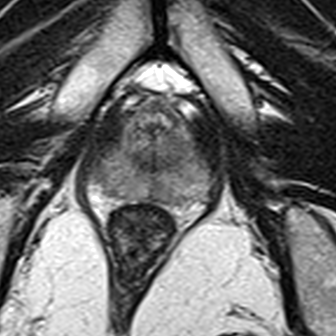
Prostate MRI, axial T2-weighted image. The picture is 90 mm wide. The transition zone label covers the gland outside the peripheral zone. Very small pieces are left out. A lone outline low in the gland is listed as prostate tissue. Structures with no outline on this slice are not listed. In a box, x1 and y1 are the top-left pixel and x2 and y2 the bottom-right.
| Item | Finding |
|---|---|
| Peripheral zone (PZ) | box x1=99 y1=116 x2=209 y2=204 |
| Transition zone | box x1=132 y1=123 x2=181 y2=172 |
| Gland size | 29 x 24 mm (transverse x anteroposterior) |
| Transition zone share | about 25% of the gland's area |